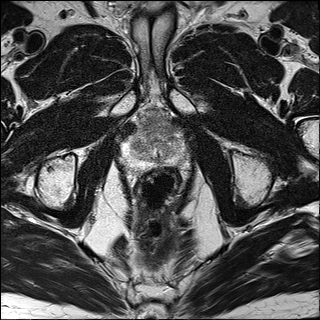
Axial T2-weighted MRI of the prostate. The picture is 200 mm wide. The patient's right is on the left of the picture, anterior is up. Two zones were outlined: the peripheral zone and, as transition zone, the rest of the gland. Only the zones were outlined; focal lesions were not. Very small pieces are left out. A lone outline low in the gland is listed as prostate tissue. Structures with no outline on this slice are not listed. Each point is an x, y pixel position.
This slice is at the apex. Peripheral zone (PZ): (127, 152). Position of the transition zone: (155, 140). The peripheral zone has higher T2 signal than the transition zone.